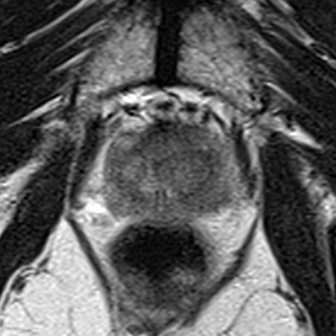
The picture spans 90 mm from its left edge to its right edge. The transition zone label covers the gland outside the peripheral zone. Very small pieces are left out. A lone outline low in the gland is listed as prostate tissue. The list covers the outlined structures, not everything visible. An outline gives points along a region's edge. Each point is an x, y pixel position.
Prostate MRI, axial T2-weighted image. Position of the peripheral zone (PZ): outline 157,123 200,127 223,147 228,192 213,209 122,216 107,203 100,183 107,149, except outline 155,132 181,132 210,157 212,178 202,193 155,203 139,203 123,192 121,161. Transition zone: outline 155,131 181,131 211,157 203,193 154,204 123,193 120,161. The gland measures 34 mm transverse by 25 mm anteroposterior on this slice. About 50% of the gland's area here is transition zone.